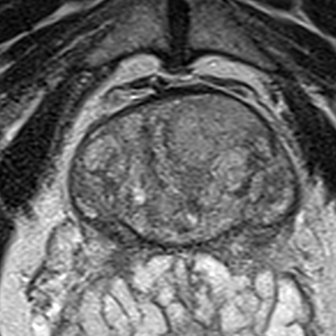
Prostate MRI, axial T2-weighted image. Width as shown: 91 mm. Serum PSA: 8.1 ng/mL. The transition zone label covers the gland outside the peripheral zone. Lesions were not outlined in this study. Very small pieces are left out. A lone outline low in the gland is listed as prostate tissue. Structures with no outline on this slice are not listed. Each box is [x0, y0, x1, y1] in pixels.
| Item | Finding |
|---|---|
| Transition zone | box [72, 91, 294, 246] |